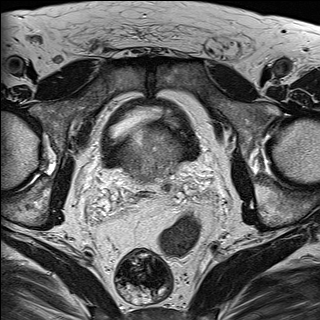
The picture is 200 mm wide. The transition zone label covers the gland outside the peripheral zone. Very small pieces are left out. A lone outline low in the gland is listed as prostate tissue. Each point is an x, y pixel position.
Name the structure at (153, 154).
The transition zone.
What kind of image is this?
T2-weighted prostate MRI, transverse slice.
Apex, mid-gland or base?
Base.